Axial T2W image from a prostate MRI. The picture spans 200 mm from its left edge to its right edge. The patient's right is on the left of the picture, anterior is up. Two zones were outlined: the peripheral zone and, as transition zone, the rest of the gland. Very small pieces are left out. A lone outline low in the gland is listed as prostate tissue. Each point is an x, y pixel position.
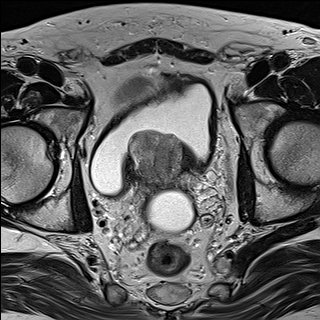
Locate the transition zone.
(156, 158).